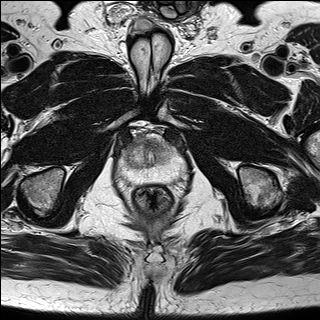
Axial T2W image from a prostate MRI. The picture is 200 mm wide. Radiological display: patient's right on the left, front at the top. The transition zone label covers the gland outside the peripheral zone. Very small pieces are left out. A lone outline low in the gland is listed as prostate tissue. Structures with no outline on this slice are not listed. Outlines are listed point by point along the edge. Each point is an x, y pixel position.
- This slice is at the apex.
- Position of the peripheral zone (PZ): outline 147,134 161,136 181,153 183,168 173,182 165,185 137,185 129,181 123,173 120,159 128,149 130,160 138,165 152,165 162,159 164,152 159,143 152,139 139,139.
- The transition zone (TZ) is at outline 144,137 163,146 165,155 159,164 137,166 129,161 129,146.
- The peripheral zone is hyperintense to the transition zone.